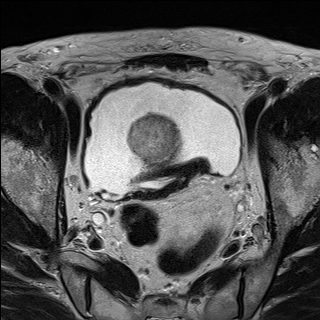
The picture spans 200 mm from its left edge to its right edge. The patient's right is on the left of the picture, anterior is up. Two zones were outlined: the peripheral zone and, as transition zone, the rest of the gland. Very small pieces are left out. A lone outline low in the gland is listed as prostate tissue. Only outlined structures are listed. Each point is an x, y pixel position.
- Axial T2-weighted MRI of the prostate.
- This slice is at the base.
- The transition zone (TZ) is at (152, 136).